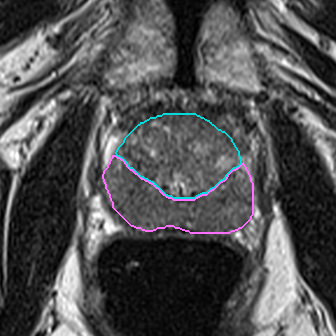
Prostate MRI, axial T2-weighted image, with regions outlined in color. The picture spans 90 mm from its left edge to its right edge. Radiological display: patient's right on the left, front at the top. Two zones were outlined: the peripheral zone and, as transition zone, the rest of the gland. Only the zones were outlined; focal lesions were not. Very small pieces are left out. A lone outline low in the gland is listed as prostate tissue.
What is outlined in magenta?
The peripheral zone.
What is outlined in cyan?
The transition zone.
The gland measures 41 mm transverse by 33 mm anteroposterior on this slice.